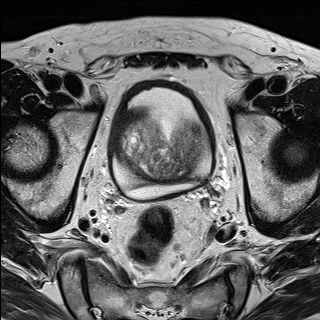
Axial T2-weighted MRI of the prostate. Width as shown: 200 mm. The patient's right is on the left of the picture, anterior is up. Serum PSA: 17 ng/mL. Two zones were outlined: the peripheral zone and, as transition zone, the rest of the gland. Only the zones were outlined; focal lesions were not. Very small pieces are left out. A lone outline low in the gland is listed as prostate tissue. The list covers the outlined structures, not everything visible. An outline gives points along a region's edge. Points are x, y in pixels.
This slice is at the base. Transition zone: outline (148, 115) (167, 133) (182, 119) (198, 124) (202, 149) (188, 173) (176, 179) (153, 178) (125, 154) (121, 145) (125, 127).